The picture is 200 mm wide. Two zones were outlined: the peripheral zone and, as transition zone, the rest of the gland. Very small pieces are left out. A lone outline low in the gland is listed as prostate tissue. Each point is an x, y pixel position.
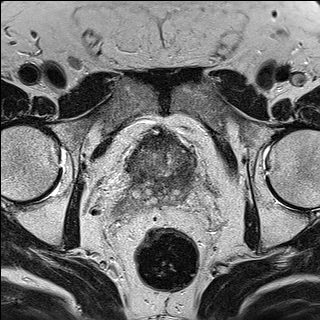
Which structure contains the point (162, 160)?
The transition zone (TZ).
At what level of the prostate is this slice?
Base.
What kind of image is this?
Axial T2W image from a prostate MRI.